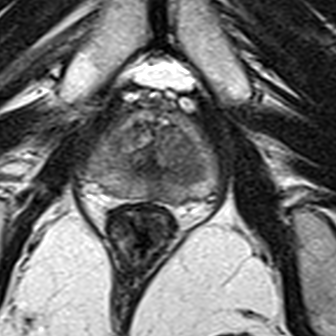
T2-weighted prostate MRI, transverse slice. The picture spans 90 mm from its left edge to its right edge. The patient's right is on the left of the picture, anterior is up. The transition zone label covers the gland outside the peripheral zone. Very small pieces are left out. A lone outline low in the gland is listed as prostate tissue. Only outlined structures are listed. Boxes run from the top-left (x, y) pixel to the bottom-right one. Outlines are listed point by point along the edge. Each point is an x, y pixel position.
The slice passes through the prostate at the mid-gland. Position of the peripheral zone: outline 139,110 195,119 221,172 211,196 182,205 126,201 89,178 93,147, with a gap at outline 153,118 176,123 197,144 204,158 197,176 144,181 125,176 113,164 113,142 134,123. Transition zone: box (111, 118) to (204, 181). The gland measures 36 mm transverse by 25 mm anteroposterior on this slice. The transition zone makes up about 45% of the gland's cross-section.